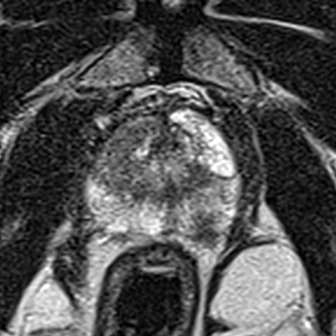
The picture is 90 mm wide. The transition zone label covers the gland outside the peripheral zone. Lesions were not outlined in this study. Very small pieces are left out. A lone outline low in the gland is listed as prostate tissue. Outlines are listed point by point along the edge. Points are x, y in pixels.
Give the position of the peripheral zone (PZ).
Outline 172,111 196,111 224,139 236,163 239,193 227,227 212,237 176,230 109,237 87,199 92,171 110,186 140,198 174,198 194,184 199,160 171,127.
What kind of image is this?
T2-weighted prostate MRI, transverse slice.
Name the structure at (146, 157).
The transition zone.